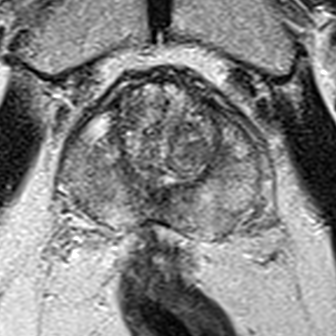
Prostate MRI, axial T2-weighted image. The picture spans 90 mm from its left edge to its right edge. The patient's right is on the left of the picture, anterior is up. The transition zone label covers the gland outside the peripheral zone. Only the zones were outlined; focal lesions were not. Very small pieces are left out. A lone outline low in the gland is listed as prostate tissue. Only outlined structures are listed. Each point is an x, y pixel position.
- This slice is at the mid-gland.
- Position of the peripheral zone (PZ): (105, 186).
- The transition zone (TZ) is at (168, 135).